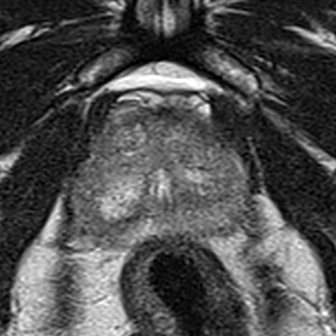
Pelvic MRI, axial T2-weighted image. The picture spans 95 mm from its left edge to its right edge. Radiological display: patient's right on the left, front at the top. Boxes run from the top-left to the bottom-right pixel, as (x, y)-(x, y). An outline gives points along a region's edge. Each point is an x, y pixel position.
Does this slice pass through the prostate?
Yes.
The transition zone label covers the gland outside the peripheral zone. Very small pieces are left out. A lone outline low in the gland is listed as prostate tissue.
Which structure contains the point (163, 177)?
The prostate.
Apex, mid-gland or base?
Apex.